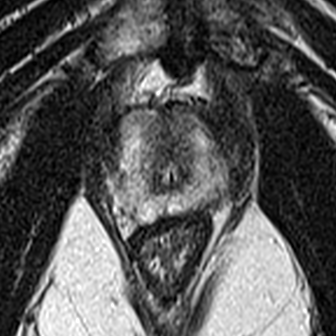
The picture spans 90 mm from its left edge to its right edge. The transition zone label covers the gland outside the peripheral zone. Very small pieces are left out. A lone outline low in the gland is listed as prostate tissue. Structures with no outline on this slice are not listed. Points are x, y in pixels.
Axial T2W image from a prostate MRI. Peripheral zone (PZ): (134, 129). Position of the transition zone: (168, 159). The peripheral zone has higher T2 signal than the transition zone.